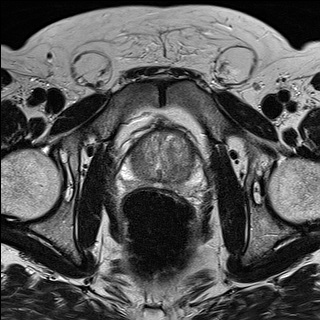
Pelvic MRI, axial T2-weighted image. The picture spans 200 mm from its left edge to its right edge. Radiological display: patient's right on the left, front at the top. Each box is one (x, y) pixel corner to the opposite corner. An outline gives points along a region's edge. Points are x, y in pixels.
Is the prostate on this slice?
Yes.
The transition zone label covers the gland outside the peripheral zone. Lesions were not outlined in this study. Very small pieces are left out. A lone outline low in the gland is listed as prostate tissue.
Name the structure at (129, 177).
The peripheral zone (PZ).
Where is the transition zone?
(163, 156).